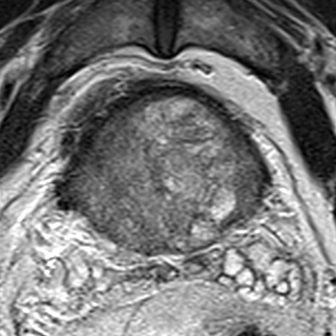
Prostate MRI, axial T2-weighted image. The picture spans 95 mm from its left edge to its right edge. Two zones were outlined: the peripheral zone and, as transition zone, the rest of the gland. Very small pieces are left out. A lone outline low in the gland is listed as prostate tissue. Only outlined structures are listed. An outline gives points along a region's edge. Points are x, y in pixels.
Transition zone (TZ): outline 156,88 187,90 221,108 257,152 263,181 236,225 182,249 143,251 93,225 75,194 75,171 95,128.